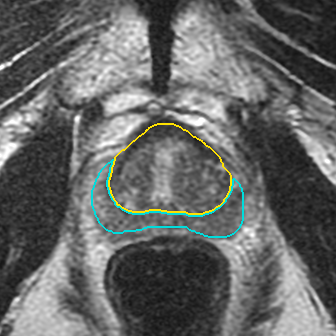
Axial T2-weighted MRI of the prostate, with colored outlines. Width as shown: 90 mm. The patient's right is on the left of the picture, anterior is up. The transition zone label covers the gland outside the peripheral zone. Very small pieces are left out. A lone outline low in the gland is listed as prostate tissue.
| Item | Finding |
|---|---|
| Cyan | peripheral zone (PZ) |
| Yellow | transition zone |
About 65% of the gland's area here is transition zone.